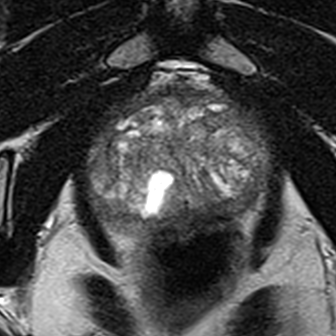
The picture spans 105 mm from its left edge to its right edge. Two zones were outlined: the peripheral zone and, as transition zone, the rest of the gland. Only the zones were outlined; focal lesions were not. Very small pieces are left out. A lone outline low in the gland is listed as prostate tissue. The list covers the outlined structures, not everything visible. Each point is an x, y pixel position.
Findings: Axial T2-weighted MRI of the prostate. This slice is at the apex. The peripheral zone is at (129, 225). Transition zone (TZ): (172, 152). On this slice the prostate is 58 mm wide and 44 mm front to back. About 95% of the gland's area here is transition zone.